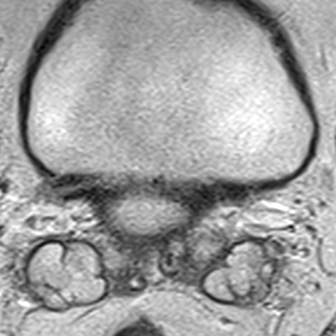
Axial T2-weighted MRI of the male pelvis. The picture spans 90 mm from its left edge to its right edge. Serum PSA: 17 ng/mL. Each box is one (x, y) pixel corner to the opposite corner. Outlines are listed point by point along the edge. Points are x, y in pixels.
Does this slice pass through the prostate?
This slice does not pass through the prostate. The slice lies above the base of the gland.